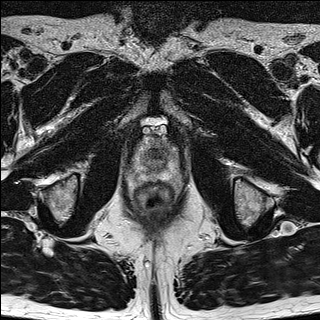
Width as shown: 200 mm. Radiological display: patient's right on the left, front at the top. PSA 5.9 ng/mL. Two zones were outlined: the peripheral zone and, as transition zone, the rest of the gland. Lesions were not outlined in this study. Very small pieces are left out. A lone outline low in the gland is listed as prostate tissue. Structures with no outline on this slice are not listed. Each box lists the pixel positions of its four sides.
T2-weighted prostate MRI, transverse slice. This slice is at the apex. Position of the peripheral zone: box left=130, top=136, right=181, bottom=182. Position of the transition zone (TZ): box left=140, top=146, right=168, bottom=170. The gland measures 32 mm transverse by 29 mm anteroposterior on this slice. The transition zone makes up about 25% of the gland's cross-section. The peripheral zone is hyperintense to the transition zone.